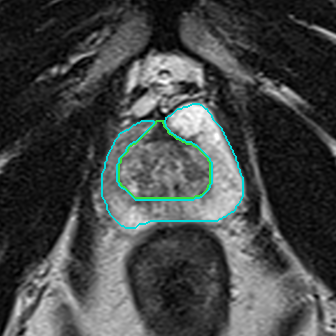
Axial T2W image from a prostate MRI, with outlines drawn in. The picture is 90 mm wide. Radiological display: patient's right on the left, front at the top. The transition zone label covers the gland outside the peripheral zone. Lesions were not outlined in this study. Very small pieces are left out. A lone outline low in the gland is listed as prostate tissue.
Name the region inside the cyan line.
The peripheral zone.
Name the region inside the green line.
The transition zone (TZ).
The gland measures 38 mm transverse by 34 mm anteroposterior on this slice. The peripheral zone is hyperintense to the transition zone.